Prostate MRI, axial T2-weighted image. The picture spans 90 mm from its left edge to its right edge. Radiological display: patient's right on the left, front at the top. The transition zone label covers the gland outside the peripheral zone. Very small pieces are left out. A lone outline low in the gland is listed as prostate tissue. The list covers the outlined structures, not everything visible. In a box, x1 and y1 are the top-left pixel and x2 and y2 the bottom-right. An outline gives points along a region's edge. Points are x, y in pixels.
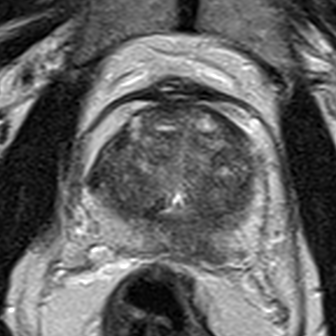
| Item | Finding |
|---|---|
| Level | mid-gland |
| Peripheral zone | outline 244,131 264,162 269,185 264,227 248,252 217,259 183,252 146,254 115,249 101,240 82,207 80,193 85,184 118,214 137,221 177,228 204,228 230,214 248,191 |
| Transition zone (TZ) | box x1=87 y1=102 x2=248 y2=228 |
| Peripheral zone signal | hyperintense to the transition zone |